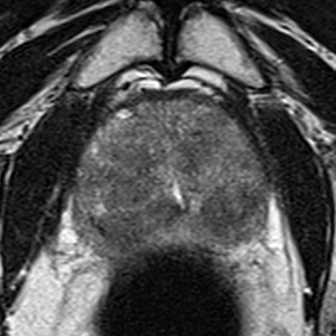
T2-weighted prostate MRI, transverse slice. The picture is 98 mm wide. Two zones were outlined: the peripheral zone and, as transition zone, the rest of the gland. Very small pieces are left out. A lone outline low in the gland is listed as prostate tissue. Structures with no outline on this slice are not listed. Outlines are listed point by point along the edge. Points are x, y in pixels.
Findings: Peripheral zone (PZ): outline (79, 216) (95, 232) (115, 245) (142, 245) (177, 232) (196, 236) (231, 236) (250, 231) (243, 240) (225, 249) (209, 245) (171, 245) (138, 254) (134, 258) (123, 258) (112, 256) (90, 243) (79, 223). Position of the transition zone: outline (167, 92) (202, 96) (249, 131) (272, 176) (272, 198) (253, 231) (114, 246) (76, 218) (71, 181) (90, 131) (129, 100). About 95% of the gland's area here is transition zone.